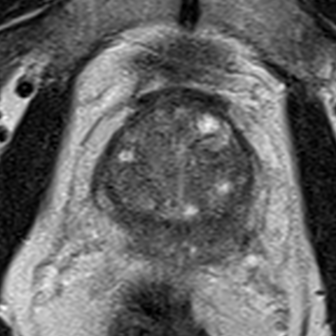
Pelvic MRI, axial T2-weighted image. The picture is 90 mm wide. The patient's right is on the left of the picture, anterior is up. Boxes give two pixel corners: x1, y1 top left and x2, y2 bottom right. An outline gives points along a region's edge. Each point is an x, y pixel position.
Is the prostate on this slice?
Yes.
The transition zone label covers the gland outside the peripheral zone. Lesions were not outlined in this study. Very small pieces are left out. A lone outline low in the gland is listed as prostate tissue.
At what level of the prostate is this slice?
Mid-gland.
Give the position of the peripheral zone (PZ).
Outline 246,145 257,164 255,195 245,237 226,256 176,259 136,249 110,225 94,198 96,178 105,177 123,214 172,231 197,233 213,226 238,206 248,177.
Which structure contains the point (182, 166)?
The transition zone (TZ).